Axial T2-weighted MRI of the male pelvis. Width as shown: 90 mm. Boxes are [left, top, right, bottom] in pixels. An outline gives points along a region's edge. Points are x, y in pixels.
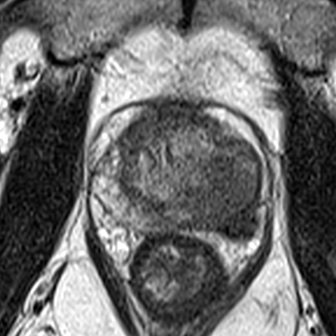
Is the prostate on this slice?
Yes.
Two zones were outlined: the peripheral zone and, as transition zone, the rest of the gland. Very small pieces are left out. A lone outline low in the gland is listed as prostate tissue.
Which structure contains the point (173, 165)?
The transition zone.
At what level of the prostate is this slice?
Mid-gland.
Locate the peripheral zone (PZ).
Outline 229,130 252,148 259,167 257,217 247,236 230,237 218,230 146,234 117,222 96,194 96,172 121,142 124,183 137,201 161,209 197,204 224,168.